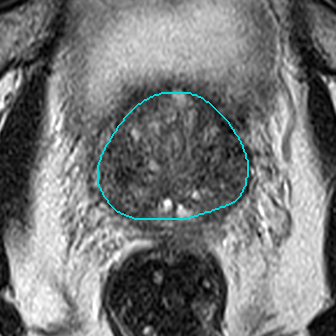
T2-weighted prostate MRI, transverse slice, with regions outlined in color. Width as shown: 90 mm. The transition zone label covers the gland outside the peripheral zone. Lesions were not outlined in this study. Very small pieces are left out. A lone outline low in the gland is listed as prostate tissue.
The cyan line outlines the transition zone (TZ).